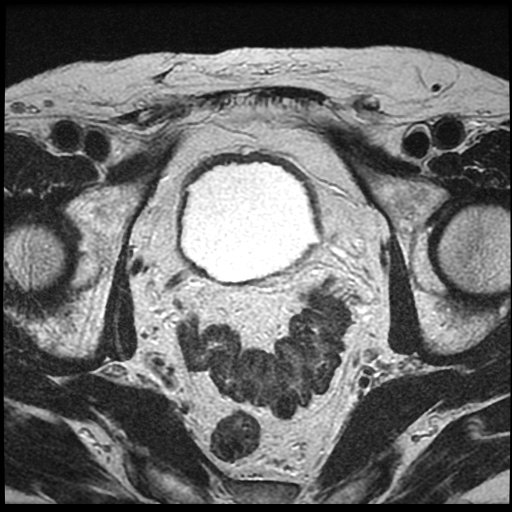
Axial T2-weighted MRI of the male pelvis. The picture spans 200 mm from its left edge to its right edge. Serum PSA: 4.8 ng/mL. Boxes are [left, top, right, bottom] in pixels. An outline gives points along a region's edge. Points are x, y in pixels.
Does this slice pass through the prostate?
This slice does not pass through the prostate. The slice lies above the base of the gland.